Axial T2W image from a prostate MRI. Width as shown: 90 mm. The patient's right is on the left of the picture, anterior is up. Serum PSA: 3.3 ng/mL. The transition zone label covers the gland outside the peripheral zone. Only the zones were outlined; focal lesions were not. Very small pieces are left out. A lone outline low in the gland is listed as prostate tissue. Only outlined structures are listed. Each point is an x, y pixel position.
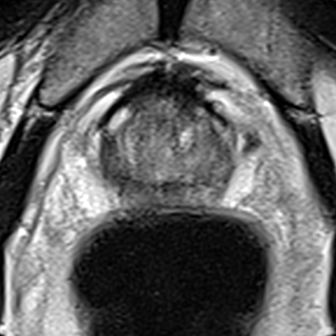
- Position of the peripheral zone: (94, 190).
- The transition zone (TZ) is at (147, 143).
- The peripheral zone has higher T2 signal than the transition zone.